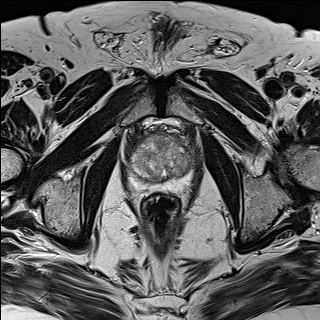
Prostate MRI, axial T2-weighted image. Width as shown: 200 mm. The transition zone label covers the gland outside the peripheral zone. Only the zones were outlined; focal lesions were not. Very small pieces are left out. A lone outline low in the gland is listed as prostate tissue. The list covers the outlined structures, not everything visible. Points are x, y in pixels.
- Level: apex.
- Peripheral zone: (173, 186).
- Transition zone: (159, 156).
- The gland measures 41 mm transverse by 40 mm anteroposterior on this slice.
- The transition zone makes up about 70% of the gland's cross-section.
- The peripheral zone has higher T2 signal than the transition zone.